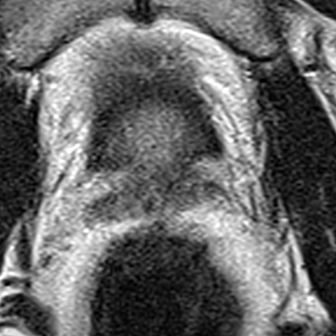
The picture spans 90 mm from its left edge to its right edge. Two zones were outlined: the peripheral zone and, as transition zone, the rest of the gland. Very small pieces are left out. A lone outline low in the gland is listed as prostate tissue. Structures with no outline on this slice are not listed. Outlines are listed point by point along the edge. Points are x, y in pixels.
Findings: T2-weighted prostate MRI, transverse slice. The slice passes through the prostate at the base. Position of the transition zone (TZ): outline 136,97 179,105 196,133 193,151 162,167 117,159 106,125.